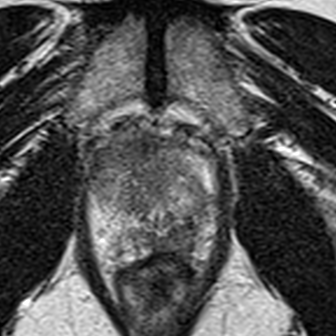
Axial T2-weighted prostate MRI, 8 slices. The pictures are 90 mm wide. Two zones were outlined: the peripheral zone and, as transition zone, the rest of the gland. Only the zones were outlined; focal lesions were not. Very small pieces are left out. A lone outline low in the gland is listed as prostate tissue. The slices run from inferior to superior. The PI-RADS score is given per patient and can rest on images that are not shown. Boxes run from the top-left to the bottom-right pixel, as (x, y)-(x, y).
Picture 1, apex. The outlined prostate tissue is at box (101, 150)-(195, 213).
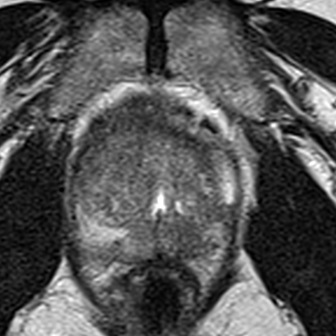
Picture 2, apex. Transition zone: box (83, 122)-(218, 225).
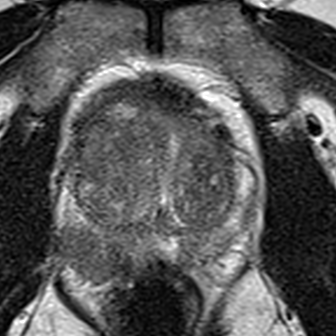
Picture 3, mid-gland. Position of the transition zone: box (73, 80)-(234, 232).
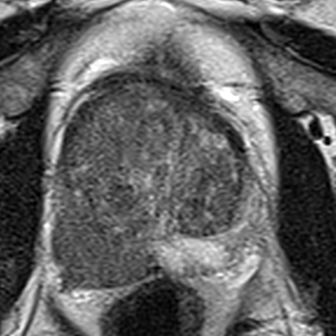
Picture 4, mid-gland. Transition zone: box (66, 75)-(246, 239).
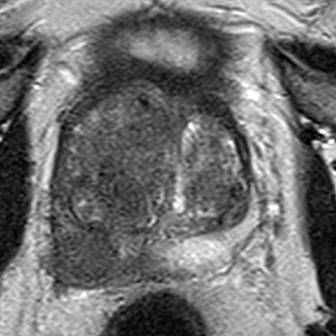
Picture 5, mid-gland. Position of the transition zone: box (57, 78)-(244, 236).
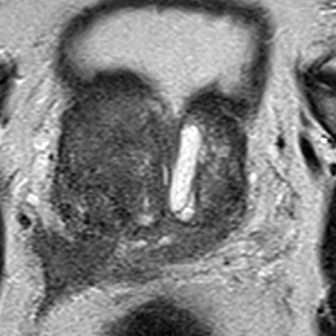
Picture 6, mid-gland. Position of the transition zone: box (62, 87)-(241, 243).
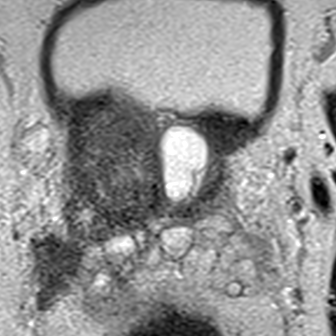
Picture 7, base. Position of the transition zone: box (73, 101)-(220, 220).
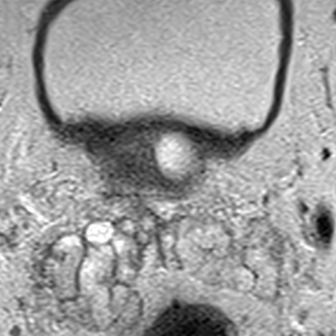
Picture 8, base. Position of the transition zone: box (111, 124)-(199, 187).
Largest cross-section: about 55 x 56 mm (transverse x anteroposterior). Assessment category: PI-RADS 5 (clinically significant cancer highly likely).